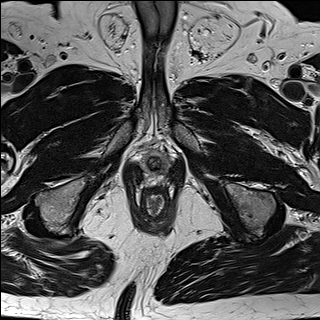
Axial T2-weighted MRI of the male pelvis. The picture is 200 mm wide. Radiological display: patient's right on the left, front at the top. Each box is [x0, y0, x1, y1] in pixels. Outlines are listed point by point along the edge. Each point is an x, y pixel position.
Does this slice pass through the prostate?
No. The slice lies below the apex of the gland.